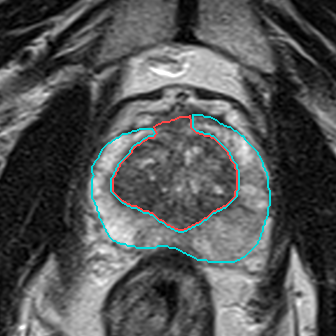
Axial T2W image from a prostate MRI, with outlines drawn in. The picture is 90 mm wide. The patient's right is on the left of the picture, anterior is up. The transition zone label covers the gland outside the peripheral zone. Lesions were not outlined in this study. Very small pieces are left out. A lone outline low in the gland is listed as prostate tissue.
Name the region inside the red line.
The transition zone.
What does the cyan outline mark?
The peripheral zone (PZ).
On this slice the prostate is 48 mm wide and 40 mm front to back. The peripheral zone has higher T2 signal than the transition zone.